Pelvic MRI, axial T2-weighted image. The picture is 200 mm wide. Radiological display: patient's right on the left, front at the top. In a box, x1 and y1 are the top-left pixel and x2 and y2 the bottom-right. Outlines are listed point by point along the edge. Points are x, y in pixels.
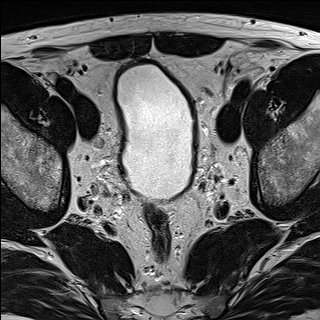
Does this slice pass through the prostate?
The prostate is not on this slice. The slice is superior to the prostate base.